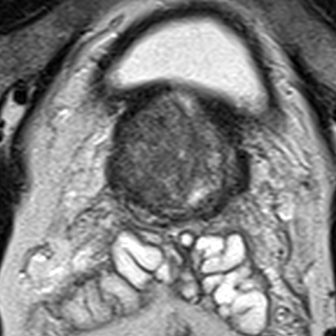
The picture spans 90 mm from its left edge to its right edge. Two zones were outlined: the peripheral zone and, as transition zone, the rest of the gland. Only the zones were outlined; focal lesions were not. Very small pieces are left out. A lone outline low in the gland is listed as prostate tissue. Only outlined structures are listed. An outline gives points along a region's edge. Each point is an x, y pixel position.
- Prostate MRI, axial T2-weighted image.
- The slice passes through the prostate at the base.
- Transition zone (TZ): outline 172,86 204,97 240,169 216,212 186,223 142,216 110,173 127,115.